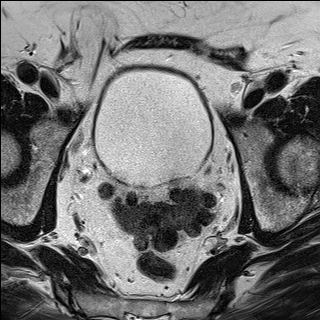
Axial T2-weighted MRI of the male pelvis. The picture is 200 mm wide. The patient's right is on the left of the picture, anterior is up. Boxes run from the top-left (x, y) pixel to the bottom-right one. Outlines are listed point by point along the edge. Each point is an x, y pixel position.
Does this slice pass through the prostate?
The prostate is not on this slice. The slice lies above the base of the gland.